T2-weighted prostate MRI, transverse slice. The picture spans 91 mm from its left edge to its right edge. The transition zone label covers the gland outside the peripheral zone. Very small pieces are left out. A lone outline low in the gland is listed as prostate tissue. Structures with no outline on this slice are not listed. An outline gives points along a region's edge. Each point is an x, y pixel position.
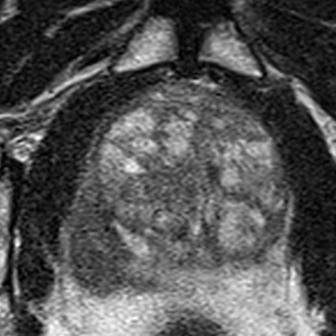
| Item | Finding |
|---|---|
| Outlined prostate tissue | outline 169,80 229,91 277,144 285,173 277,226 232,262 146,267 112,247 92,215 85,164 98,127 131,97 |